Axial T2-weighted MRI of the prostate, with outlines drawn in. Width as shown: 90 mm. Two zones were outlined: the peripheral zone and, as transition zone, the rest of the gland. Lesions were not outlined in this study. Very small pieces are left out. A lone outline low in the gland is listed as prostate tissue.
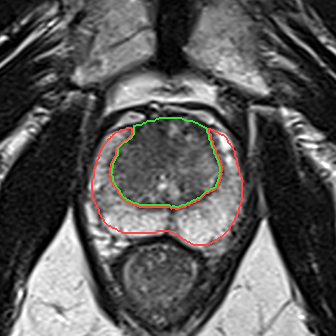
{"red": "peripheral zone (PZ)", "green": "transition zone"}